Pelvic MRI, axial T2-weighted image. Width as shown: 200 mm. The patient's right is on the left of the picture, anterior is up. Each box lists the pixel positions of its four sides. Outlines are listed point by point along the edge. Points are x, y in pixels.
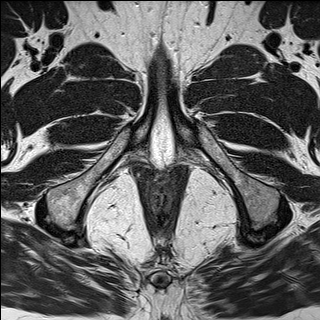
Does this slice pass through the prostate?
No. The slice lies below the apex of the gland.